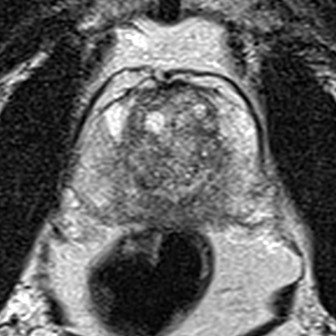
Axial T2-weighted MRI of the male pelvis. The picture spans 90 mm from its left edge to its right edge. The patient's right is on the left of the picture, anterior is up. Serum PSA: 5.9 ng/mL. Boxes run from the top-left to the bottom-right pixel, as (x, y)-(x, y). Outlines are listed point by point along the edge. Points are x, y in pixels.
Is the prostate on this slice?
Yes.
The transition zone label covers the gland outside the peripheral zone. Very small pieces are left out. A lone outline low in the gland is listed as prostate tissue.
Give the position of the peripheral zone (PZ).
Outline (200, 86) (236, 102) (260, 129) (262, 171) (250, 207) (213, 225) (113, 223) (97, 216) (78, 192) (76, 160) (97, 116) (130, 93) (136, 105) (122, 153) (127, 177) (143, 193) (164, 200) (192, 200) (217, 183) (225, 160) (223, 130) (213, 101).
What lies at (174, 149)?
The transition zone (TZ).
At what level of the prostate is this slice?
Mid-gland.